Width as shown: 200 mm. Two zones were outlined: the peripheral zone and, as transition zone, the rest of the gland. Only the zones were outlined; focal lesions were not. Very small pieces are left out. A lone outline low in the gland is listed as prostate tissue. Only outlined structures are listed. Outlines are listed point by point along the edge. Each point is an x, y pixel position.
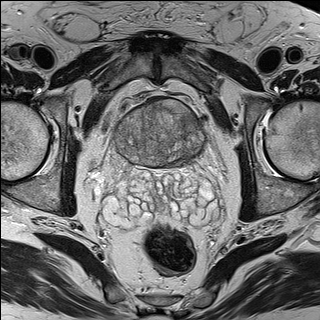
Findings: Prostate MRI, axial T2-weighted image. Transition zone: outline (164, 98) (178, 100) (193, 113) (205, 135) (200, 152) (187, 164) (167, 169) (128, 161) (114, 145) (117, 125) (134, 109).